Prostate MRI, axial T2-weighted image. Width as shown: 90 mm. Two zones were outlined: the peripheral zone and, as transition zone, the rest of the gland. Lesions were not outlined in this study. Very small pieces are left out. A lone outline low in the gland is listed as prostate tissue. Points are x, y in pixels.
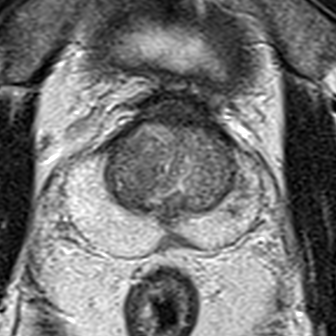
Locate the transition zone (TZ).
(164, 169).
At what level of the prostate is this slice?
Mid-gland.
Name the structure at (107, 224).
The peripheral zone.